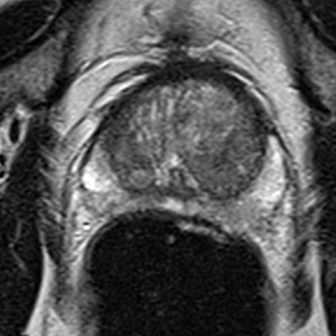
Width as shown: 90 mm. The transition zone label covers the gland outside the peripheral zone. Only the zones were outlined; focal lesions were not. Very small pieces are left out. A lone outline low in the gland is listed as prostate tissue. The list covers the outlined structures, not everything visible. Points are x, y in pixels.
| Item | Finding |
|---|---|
| Study | Axial T2-weighted MRI of the prostate |
| Peripheral zone | (103, 183) |
| Transition zone (TZ) | (193, 137) |
| Peripheral zone signal | hyperintense to the transition zone |